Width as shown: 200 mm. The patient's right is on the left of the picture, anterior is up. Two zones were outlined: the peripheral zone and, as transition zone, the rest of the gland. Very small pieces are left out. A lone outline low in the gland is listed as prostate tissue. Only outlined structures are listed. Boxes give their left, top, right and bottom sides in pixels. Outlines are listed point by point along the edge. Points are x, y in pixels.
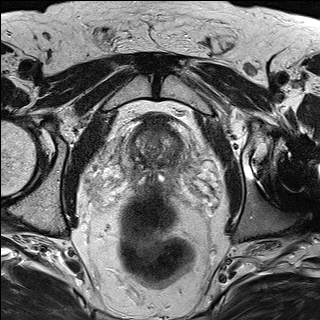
{"study": "T2-weighted prostate MRI, transverse slice", "level": "base", "peripheral zone (PZ)": "outline (128, 133) (131, 133) (129, 139) (129, 151) (132, 157) (140, 165) (147, 169) (160, 170) (171, 166) (178, 159) (181, 153) (182, 142) (190, 149) (188, 158) (179, 169) (171, 173) (161, 175) (136, 173) (130, 170) (124, 164) (120, 154) (121, 142)", "transition zone (TZ)": "box left=129, top=118, right=182, bottom=170", "gland size": "44 x 36 mm (transverse x anteroposterior)", "transition zone share": "about 75% of the gland's area", "peripheral zone signal": "hyperintense to the transition zone"}